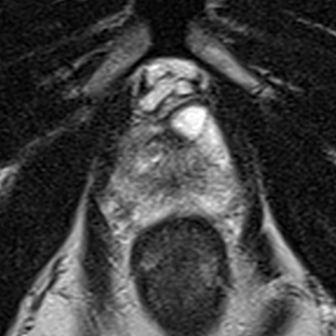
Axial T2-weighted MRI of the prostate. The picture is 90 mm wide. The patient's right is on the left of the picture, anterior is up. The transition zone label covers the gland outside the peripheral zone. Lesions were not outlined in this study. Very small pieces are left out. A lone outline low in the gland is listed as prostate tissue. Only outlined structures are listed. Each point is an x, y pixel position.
The peripheral zone is at (196, 125). The transition zone is at (168, 165). About 35% of the gland's area here is transition zone. The peripheral zone is hyperintense to the transition zone.